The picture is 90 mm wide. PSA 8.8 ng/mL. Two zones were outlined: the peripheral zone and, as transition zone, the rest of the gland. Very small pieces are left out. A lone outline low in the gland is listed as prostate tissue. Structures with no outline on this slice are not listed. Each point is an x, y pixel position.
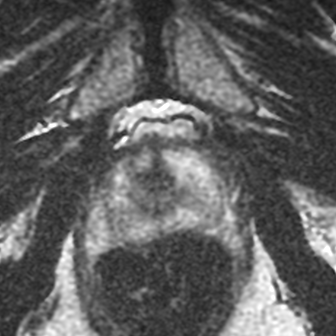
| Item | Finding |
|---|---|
| Study | Axial T2W image from a prostate MRI |
| Peripheral zone (PZ) | (115, 220) |
| Transition zone (TZ) | (154, 191) |
| Transition zone share | about 20% of the gland's area |
| Peripheral zone signal | hyperintense to the transition zone |